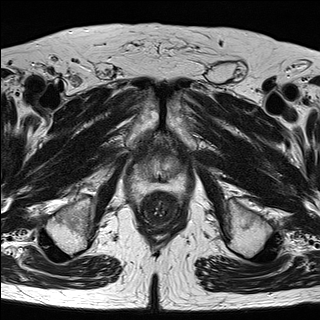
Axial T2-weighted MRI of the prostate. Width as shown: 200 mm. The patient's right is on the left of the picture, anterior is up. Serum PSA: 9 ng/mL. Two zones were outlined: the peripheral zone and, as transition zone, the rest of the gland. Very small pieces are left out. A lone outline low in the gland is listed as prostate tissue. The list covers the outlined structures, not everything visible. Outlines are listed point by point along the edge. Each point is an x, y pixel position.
Level: apex. Position of the peripheral zone: outline 149,157 145,162 145,171 150,176 159,179 172,176 177,171 177,161 180,162 187,175 187,181 183,189 175,193 159,190 148,194 142,194 134,190 130,182 131,172 136,164. Position of the transition zone: outline 153,154 176,157 178,172 163,180 149,177 143,165. The peripheral zone has higher T2 signal than the transition zone.